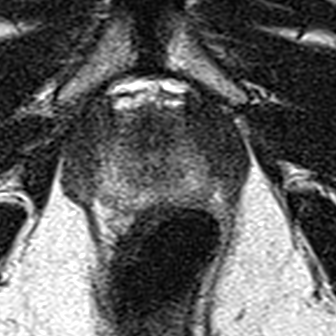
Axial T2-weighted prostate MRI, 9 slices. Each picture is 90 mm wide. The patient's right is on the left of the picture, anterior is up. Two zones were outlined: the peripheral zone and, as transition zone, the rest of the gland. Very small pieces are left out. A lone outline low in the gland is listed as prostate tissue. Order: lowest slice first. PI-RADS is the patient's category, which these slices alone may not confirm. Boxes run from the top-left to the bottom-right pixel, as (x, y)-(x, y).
Picture 1, apex. The transition zone is at box (119, 109)-(186, 183).
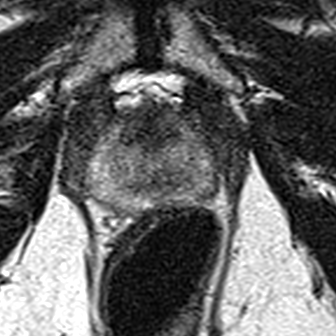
Picture 2, apex. Transition zone: box (110, 104)-(192, 190).
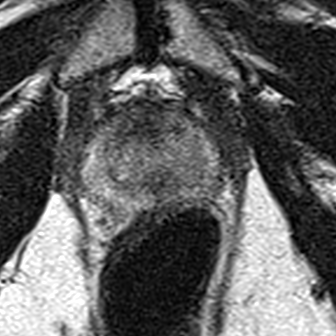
Picture 3, mid-gland. Transition zone: box (108, 99)-(196, 183).
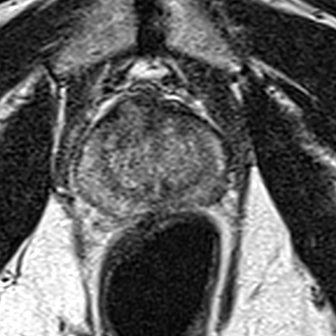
Picture 4, mid-gland. The transition zone is at box (101, 102)-(206, 195).
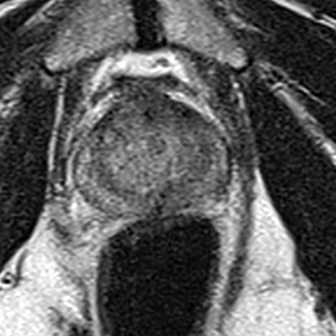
Picture 5, mid-gland. Transition zone: box (96, 91)-(206, 193).
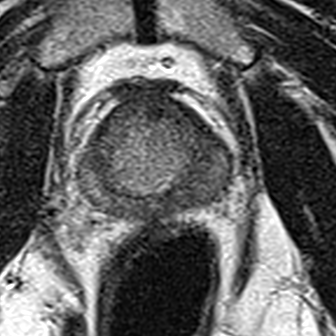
Picture 6, mid-gland. Transition zone: box (101, 97)-(200, 197).
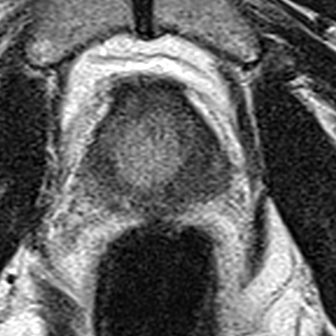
Picture 7, base. Position of the transition zone: box (99, 86)-(192, 186).
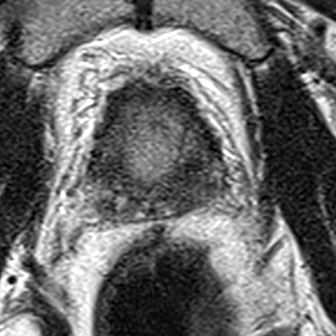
Picture 8, base. Position of the transition zone: box (101, 90)-(206, 190).
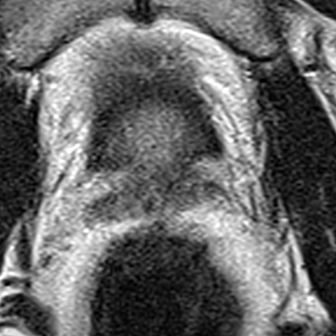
Picture 9, base. Transition zone: box (108, 99)-(194, 165).
- Largest cross-section: about 43 x 34 mm (transverse x anteroposterior).
- About 55% of the outlined gland is transition zone.
- PI-RADS 2: clinically significant cancer unlikely.